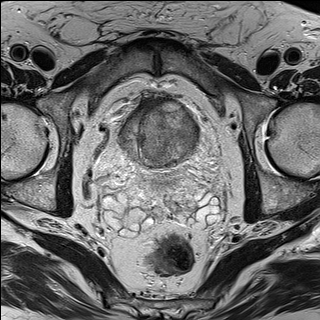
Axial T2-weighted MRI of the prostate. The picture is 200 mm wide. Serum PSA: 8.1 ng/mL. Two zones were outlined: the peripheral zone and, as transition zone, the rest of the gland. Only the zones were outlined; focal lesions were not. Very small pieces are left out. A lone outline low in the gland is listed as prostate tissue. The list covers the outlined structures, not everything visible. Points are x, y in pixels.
Position of the transition zone: (162, 133).